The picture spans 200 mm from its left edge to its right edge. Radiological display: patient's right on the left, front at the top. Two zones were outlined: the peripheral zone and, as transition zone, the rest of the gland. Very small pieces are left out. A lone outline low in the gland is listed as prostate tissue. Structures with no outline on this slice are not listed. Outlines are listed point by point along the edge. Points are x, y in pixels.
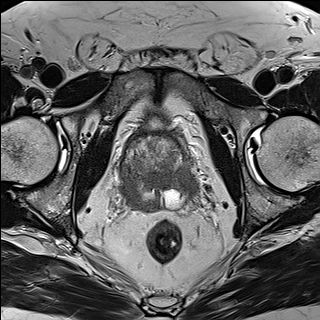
Prostate MRI, axial T2-weighted image. Level: base. Position of the peripheral zone (PZ): outline 186,163 194,189 184,205 150,213 130,206 123,172 137,178 166,179 177,175. Transition zone (TZ): outline 155,133 172,137 181,147 186,163 179,174 167,179 145,179 123,172 128,143 137,136. About 50% of the gland's area here is transition zone.